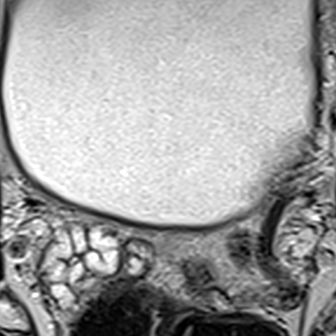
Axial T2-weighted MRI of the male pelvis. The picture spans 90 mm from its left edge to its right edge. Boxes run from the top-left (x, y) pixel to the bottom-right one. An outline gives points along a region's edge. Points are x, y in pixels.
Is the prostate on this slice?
No. The slice lies above the base of the gland.